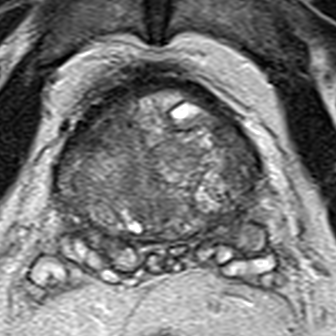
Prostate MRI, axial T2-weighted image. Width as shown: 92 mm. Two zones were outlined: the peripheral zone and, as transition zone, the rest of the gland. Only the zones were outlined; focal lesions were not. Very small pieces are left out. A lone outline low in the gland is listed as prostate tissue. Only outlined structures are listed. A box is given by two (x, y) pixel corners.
- The transition zone (TZ) is at box (58, 79)-(257, 241).